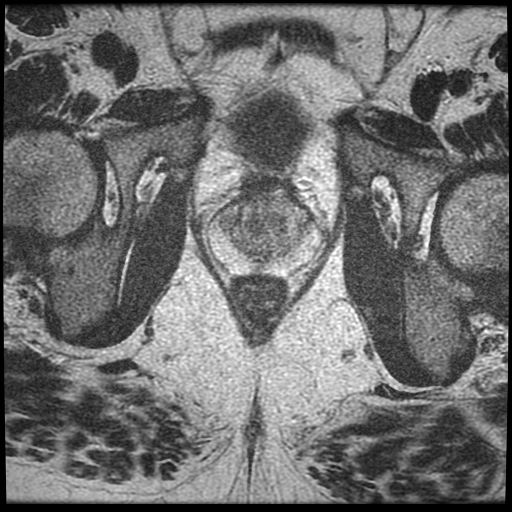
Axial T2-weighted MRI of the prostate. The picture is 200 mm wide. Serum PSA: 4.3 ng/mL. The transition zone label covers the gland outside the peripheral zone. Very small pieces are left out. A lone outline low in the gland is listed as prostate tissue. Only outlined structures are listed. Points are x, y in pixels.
Findings: This slice is at the mid-gland. The peripheral zone (PZ) is at (311, 239). Position of the transition zone (TZ): (264, 222). The transition zone makes up about 65% of the gland's cross-section. The peripheral zone is hyperintense to the transition zone.